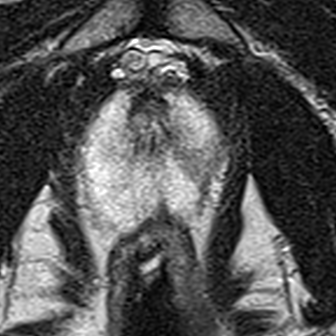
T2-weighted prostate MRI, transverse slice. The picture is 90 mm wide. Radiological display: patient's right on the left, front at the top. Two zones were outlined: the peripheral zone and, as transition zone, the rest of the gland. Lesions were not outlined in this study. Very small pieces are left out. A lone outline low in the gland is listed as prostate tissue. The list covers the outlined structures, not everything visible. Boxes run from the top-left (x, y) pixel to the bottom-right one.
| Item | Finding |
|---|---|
| Peripheral zone | box (80, 88) to (222, 225) |
| Transition zone | box (122, 85) to (187, 167) |
| Gland size | 38 x 38 mm (transverse x anteroposterior) |
| Transition zone share | about 25% of the gland's area |
| Peripheral zone signal | hyperintense to the transition zone |